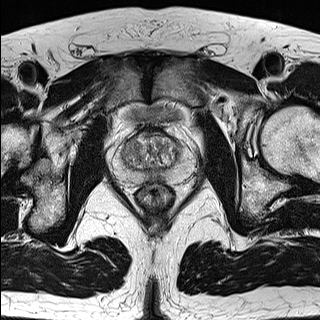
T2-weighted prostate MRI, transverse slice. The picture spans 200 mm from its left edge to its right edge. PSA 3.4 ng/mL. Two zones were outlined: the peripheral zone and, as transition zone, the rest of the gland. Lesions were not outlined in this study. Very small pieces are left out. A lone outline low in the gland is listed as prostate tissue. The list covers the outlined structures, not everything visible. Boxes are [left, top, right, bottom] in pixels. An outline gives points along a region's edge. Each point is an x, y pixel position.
Findings: Level: mid-gland. Position of the peripheral zone: outline 178,140 186,143 197,157 196,168 185,181 180,183 148,181 141,184 129,184 123,183 115,177 112,161 116,151 125,141 124,157 127,162 137,169 150,170 168,167 176,160 178,155 176,142. The transition zone is at box [124, 131, 178, 170]. On this slice the prostate is 53 mm wide and 33 mm front to back. The peripheral zone is hyperintense to the transition zone.